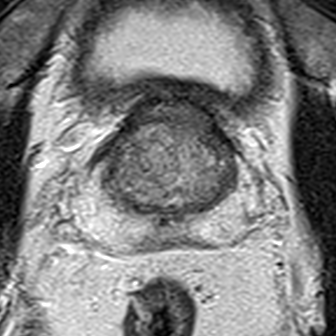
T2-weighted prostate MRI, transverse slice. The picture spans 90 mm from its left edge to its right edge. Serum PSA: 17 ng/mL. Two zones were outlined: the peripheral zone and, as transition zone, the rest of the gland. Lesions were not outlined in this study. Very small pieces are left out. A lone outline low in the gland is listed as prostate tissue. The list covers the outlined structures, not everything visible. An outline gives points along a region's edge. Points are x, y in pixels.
Level: mid-gland. Position of the peripheral zone (PZ): outline (104, 151) (110, 154) (110, 191) (128, 205) (167, 216) (195, 214) (221, 200) (234, 178) (235, 152) (259, 184) (250, 230) (228, 247) (108, 249) (96, 244) (77, 222) (77, 200) (91, 162). Position of the transition zone (TZ): outline (159, 106) (195, 108) (235, 151) (230, 190) (202, 213) (153, 215) (109, 192) (105, 149) (131, 118). The gland measures 49 mm transverse by 38 mm anteroposterior on this slice. The peripheral zone has higher T2 signal than the transition zone.